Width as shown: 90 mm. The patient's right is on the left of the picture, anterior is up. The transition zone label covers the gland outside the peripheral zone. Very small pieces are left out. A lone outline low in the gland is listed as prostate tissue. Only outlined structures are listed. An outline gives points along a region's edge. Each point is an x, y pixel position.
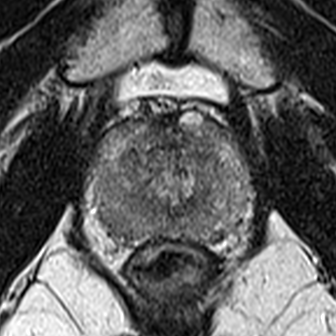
{"study": "Axial T2-weighted MRI of the prostate", "peripheral zone (PZ)": "outline 133,122 139,128 124,156 128,179 137,197 159,209 186,209 205,196 214,175 212,144 224,128 247,172 247,199 238,217 214,234 124,239 110,232 93,194 93,168 105,139", "transition zone (TZ)": "outline 145,120 202,120 217,130 212,185 195,206 158,209 131,190 124,155"}